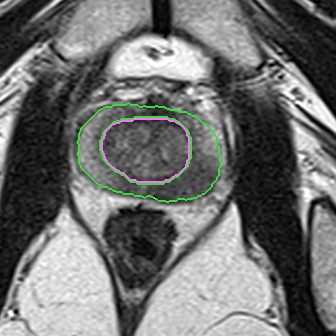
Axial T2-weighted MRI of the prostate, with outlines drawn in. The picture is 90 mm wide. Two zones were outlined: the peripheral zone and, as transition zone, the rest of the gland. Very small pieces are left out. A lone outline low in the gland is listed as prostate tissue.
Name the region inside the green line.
The peripheral zone.
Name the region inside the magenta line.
The transition zone (TZ).
The transition zone makes up about 40% of the gland's cross-section.